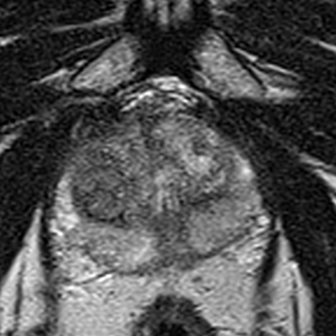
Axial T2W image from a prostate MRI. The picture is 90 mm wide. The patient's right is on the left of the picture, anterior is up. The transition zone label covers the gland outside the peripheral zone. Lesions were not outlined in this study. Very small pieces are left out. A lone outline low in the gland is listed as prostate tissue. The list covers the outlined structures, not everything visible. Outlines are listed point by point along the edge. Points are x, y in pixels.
Position of the peripheral zone (PZ): outline 240,151 251,158 261,182 256,218 239,237 190,263 166,270 107,265 88,253 62,220 60,184 71,170 81,203 96,218 145,223 220,197 235,179. The transition zone is at outline 154,112 219,127 241,149 233,187 155,223 100,223 74,194 77,157 114,124. The transition zone makes up about 55% of the gland's cross-section.